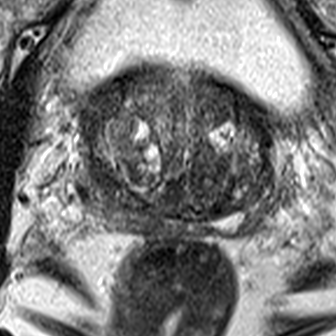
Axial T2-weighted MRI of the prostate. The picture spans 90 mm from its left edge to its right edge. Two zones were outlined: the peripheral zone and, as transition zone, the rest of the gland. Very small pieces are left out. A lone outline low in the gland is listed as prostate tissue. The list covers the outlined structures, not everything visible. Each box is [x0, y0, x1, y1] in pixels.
Level: base. Transition zone (TZ): box [100, 80, 261, 216].